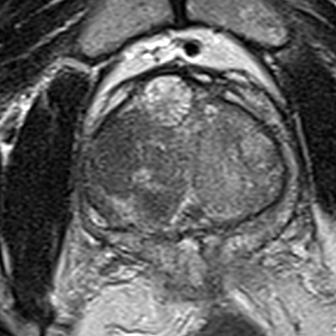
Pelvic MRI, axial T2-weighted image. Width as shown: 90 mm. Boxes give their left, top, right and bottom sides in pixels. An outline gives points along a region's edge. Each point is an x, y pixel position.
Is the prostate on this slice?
Yes.
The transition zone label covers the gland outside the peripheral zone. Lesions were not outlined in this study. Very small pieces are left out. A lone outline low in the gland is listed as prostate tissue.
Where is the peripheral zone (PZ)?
Outline (207, 86) (230, 86) (256, 93) (273, 108) (287, 129) (296, 161) (296, 184) (294, 204) (286, 222) (254, 254) (215, 266) (187, 268) (143, 261) (103, 242) (84, 221) (79, 208) (80, 185) (106, 221) (154, 238) (223, 228) (262, 212) (273, 201) (282, 176) (280, 153) (273, 139) (256, 117) (212, 97).
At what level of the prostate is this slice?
Mid-gland.
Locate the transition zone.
Outline (169, 72) (265, 123) (284, 177) (264, 213) (171, 239) (119, 229) (95, 213) (78, 184) (95, 142) (142, 83).